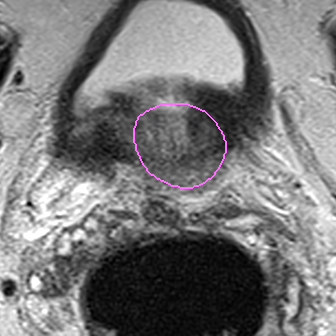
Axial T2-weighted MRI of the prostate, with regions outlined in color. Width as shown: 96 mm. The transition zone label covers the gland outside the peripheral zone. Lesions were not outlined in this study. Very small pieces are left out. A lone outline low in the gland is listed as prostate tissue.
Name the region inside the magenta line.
The transition zone (TZ).
Level: base.